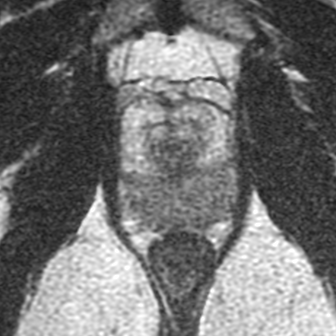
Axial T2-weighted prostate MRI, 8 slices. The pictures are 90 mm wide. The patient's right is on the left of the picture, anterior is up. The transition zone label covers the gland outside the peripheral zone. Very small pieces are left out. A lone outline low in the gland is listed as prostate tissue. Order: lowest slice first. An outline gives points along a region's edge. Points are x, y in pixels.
Picture 1, apex. The peripheral zone (PZ) is at outline (145, 97) (219, 103) (229, 113) (235, 186) (224, 219) (159, 227) (134, 208) (119, 167) (120, 127), except outline (161, 122) (187, 125) (204, 142) (198, 161) (175, 181) (147, 154) (147, 134).
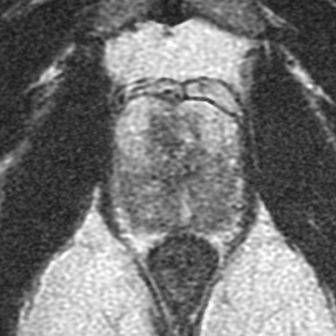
Picture 2, apex. Position of the peripheral zone (PZ): outline (143, 97) (171, 101) (168, 114) (156, 110) (148, 122) (149, 160) (168, 177) (192, 174) (209, 145) (204, 122) (178, 111) (177, 101) (213, 101) (236, 121) (242, 133) (241, 191) (235, 216) (222, 228) (160, 234) (126, 215) (114, 175) (115, 125) (124, 106).
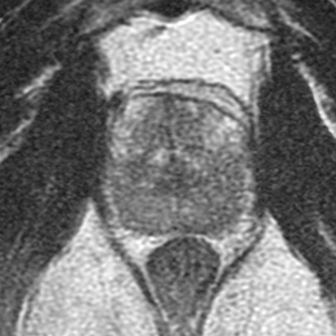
Picture 3, mid-gland. The peripheral zone (PZ) is at outline (152, 97) (163, 100) (142, 121) (133, 139) (130, 164) (135, 175) (156, 190) (187, 193) (200, 183) (209, 167) (212, 136) (183, 101) (214, 106) (244, 129) (251, 142) (253, 177) (247, 201) (228, 229) (216, 234) (133, 231) (115, 218) (108, 191) (110, 127) (125, 106).
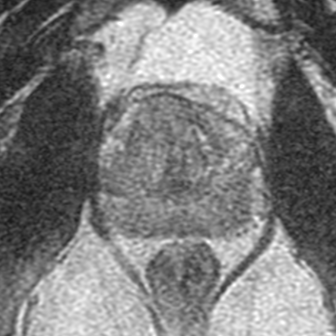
Picture 4, mid-gland. The peripheral zone (PZ) is at outline (141, 100) (145, 106) (124, 157) (127, 183) (163, 203) (200, 198) (219, 163) (219, 140) (203, 103) (209, 104) (244, 126) (255, 146) (263, 208) (251, 228) (182, 243) (139, 243) (104, 226) (95, 190) (98, 151) (115, 121).
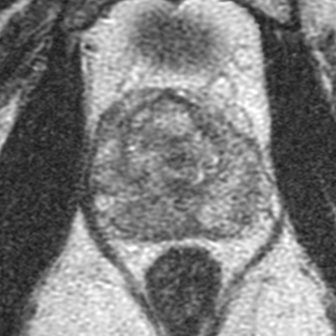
Picture 5, mid-gland. The peripheral zone (PZ) is at outline (138, 88) (162, 91) (126, 131) (124, 158) (143, 187) (175, 203) (192, 203) (214, 194) (231, 172) (231, 154) (225, 140) (180, 91) (220, 95) (241, 110) (261, 140) (272, 170) (269, 205) (251, 232) (242, 237) (135, 241) (118, 237) (105, 225) (91, 197) (97, 129) (114, 104).
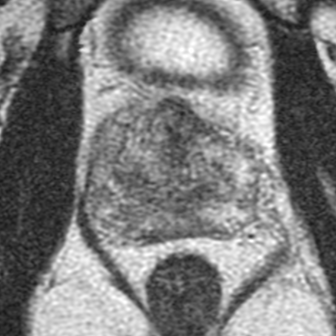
Picture 6, mid-gland. Position of the peripheral zone (PZ): outline (121, 107) (130, 111) (132, 121) (117, 159) (117, 174) (138, 200) (171, 212) (192, 213) (201, 208) (215, 193) (222, 174) (215, 148) (215, 124) (220, 123) (244, 136) (260, 158) (263, 172) (257, 217) (229, 237) (186, 237) (137, 247) (104, 241) (86, 208) (86, 182) (97, 129).
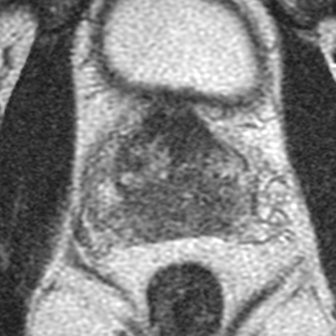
Picture 7, base. The peripheral zone (PZ) is at outline (137, 118) (140, 127) (113, 165) (113, 176) (130, 202) (160, 213) (185, 213) (202, 206) (225, 181) (225, 146) (244, 160) (250, 176) (247, 226) (240, 231) (132, 243) (113, 243) (95, 234) (83, 212) (86, 156) (102, 137).
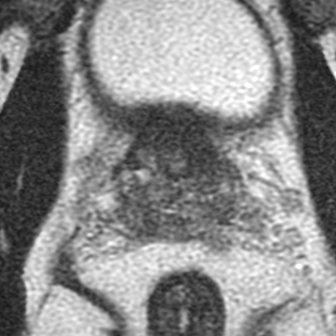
Picture 8, base. The transition zone is at outline (161, 109) (195, 116) (237, 173) (237, 215) (215, 239) (144, 239) (115, 200) (115, 158).
At its widest (picture 5) the gland measures 48 mm transverse by 41 mm anteroposterior. The transition zone accounts for about 40% of the outlined gland volume.